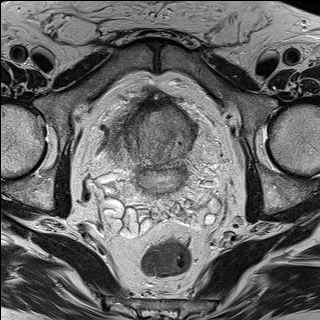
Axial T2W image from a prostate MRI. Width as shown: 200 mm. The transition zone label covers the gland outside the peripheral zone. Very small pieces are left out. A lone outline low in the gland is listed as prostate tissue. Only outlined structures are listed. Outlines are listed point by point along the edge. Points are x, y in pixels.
Findings: Position of the transition zone: outline 162,103 174,104 189,116 195,142 187,152 174,160 144,163 129,152 121,134 139,112.